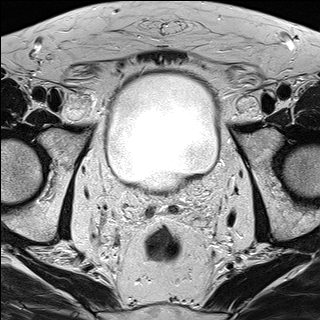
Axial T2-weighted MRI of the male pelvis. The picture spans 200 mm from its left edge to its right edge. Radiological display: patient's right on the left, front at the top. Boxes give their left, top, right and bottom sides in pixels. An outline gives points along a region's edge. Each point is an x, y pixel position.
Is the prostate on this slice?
No. The slice lies above the base of the gland.